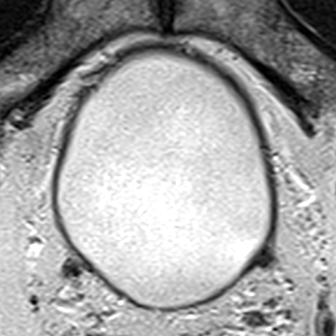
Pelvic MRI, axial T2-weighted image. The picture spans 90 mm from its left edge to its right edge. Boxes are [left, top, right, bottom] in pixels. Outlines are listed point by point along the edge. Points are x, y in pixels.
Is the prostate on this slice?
No. The slice is superior to the prostate base.